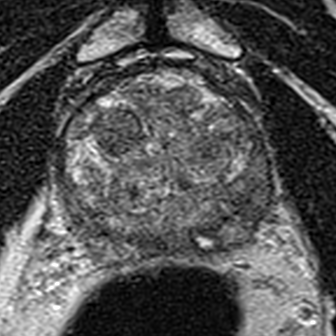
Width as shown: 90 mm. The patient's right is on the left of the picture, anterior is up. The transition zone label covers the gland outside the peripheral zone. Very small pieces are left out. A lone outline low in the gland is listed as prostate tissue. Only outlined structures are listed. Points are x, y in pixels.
Findings: T2-weighted prostate MRI, transverse slice. This slice is at the mid-gland. Position of the peripheral zone (PZ): (248, 211). The transition zone (TZ) is at (161, 156). On this slice the prostate is 57 mm wide and 49 mm front to back.